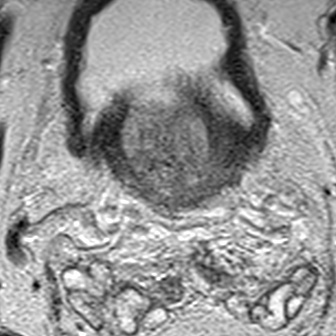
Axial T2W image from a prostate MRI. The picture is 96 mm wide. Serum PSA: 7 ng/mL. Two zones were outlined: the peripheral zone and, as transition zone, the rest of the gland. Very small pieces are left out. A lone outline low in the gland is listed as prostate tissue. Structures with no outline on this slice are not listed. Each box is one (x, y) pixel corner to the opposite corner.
{"level": "base", "transition zone": "box (120, 98) to (208, 197)"}